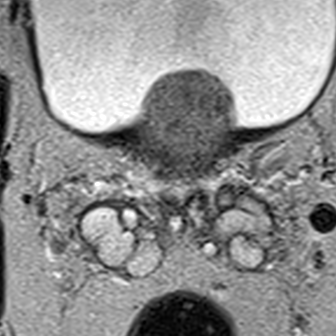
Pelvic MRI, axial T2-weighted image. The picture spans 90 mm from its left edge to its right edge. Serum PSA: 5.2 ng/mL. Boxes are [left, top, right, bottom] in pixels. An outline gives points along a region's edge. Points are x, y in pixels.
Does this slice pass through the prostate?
Yes.
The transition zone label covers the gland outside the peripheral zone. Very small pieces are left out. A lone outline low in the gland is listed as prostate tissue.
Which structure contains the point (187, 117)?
The transition zone (TZ).
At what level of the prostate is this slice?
Base.